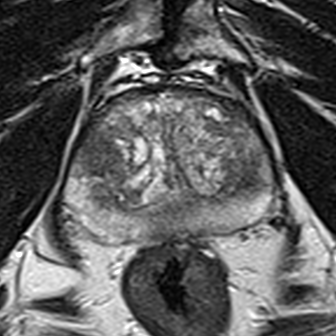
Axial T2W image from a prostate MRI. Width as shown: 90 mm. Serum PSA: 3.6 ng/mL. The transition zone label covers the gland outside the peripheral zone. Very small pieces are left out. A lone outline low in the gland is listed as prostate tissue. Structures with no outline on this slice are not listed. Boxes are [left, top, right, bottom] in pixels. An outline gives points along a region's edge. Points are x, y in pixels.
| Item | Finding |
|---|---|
| Peripheral zone | outline 252,133 262,142 272,167 274,197 265,215 251,224 157,242 104,242 79,228 71,216 69,177 84,145 83,159 92,182 117,205 183,210 228,198 246,185 255,164 |
| Transition zone (TZ) | box [83, 86, 255, 210] |
| Gland size | 55 x 42 mm (transverse x anteroposterior) |